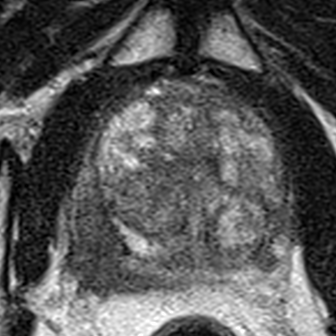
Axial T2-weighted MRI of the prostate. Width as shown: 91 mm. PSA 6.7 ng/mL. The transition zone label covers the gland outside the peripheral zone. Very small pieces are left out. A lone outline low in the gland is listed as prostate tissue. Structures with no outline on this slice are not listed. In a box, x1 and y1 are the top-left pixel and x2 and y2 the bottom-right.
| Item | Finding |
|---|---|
| Transition zone | box x1=87 y1=77 x2=286 y2=269 |